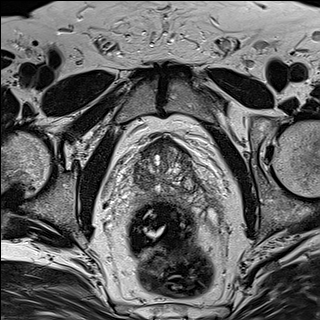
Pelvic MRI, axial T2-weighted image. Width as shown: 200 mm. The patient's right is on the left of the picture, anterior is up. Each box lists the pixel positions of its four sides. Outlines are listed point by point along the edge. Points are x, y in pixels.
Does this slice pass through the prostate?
Yes.
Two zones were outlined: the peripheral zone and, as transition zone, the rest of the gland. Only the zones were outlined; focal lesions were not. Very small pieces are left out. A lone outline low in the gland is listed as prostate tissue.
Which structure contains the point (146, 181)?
The peripheral zone (PZ).
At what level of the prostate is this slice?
Base.
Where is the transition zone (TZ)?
Box left=138, top=145, right=191, bottom=180.